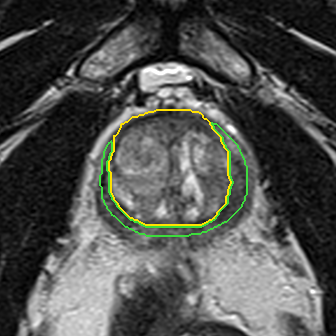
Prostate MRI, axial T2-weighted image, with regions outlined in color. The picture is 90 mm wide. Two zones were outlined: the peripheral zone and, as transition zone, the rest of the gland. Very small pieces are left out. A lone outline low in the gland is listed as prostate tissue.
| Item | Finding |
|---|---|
| Green | peripheral zone |
| Yellow | transition zone (TZ) |
On this slice the prostate is 40 mm wide and 34 mm front to back.